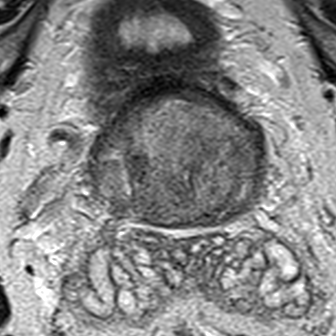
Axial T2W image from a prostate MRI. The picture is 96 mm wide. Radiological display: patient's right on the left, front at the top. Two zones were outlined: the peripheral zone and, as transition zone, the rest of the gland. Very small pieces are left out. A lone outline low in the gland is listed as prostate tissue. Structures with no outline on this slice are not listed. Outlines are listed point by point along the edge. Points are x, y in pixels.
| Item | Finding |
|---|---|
| Transition zone (TZ) | outline 176,92 208,97 249,124 265,151 260,185 240,208 207,222 139,222 102,199 92,154 122,108 |